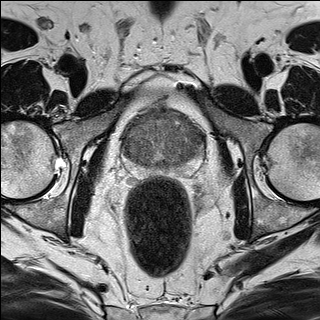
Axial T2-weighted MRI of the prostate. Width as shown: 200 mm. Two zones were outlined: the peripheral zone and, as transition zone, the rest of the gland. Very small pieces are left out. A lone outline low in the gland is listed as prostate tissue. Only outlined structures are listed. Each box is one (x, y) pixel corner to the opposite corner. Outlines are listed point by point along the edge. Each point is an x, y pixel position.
Level: mid-gland. Position of the peripheral zone (PZ): outline 203,140 205,141 204,162 202,166 195,173 188,177 179,177 165,174 155,174 146,178 137,177 125,167 122,160 122,152 124,155 129,160 139,164 143,165 146,164 153,166 183,165 187,163 195,155. The transition zone is at box (122, 112) to (204, 166). On this slice the prostate is 52 mm wide and 41 mm front to back. The transition zone makes up about 75% of the gland's cross-section. The peripheral zone has higher T2 signal than the transition zone.